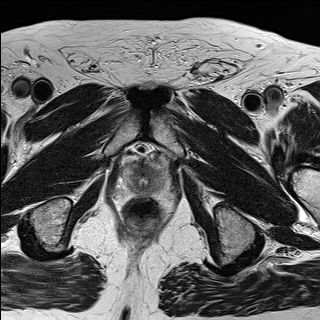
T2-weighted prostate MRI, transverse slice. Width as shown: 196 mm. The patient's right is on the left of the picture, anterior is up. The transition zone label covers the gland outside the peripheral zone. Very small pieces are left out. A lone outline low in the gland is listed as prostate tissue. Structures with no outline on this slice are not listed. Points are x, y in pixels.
This slice is at the apex. The peripheral zone is at (127, 172). Transition zone: (144, 175). On this slice the prostate is 26 mm wide and 21 mm front to back. The peripheral zone is hyperintense to the transition zone.